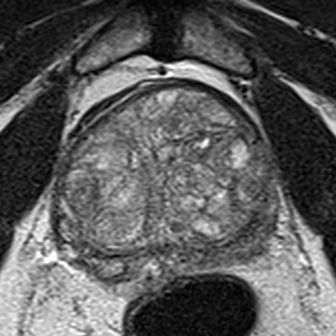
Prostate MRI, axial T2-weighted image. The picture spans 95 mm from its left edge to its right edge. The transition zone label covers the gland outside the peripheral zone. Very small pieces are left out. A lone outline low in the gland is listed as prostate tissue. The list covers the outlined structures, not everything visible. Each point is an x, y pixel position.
Findings: The slice passes through the prostate at the mid-gland. The peripheral zone is at (239, 249). The transition zone (TZ) is at (173, 167).